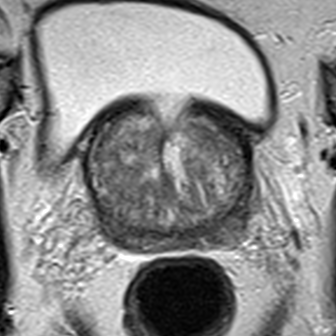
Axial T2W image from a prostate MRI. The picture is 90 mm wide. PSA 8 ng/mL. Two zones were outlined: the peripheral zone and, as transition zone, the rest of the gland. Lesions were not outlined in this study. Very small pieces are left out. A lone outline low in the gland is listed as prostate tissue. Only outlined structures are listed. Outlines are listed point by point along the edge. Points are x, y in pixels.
Findings: Level: mid-gland. Position of the peripheral zone: outline 244,194 247,201 245,236 228,249 186,247 136,252 119,244 105,230 98,214 98,210 106,212 132,228 192,231 220,221. Transition zone: outline 141,106 165,125 205,111 243,142 246,192 221,222 150,232 95,207 85,169 92,138 115,113. The transition zone makes up about 80% of the gland's cross-section.